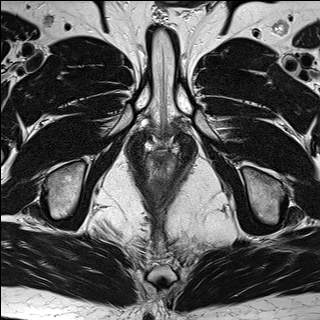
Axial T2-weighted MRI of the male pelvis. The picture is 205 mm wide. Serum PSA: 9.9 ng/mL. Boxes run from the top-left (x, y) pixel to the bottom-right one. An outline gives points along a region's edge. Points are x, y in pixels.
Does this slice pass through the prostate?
No. The slice is inferior to the prostate apex.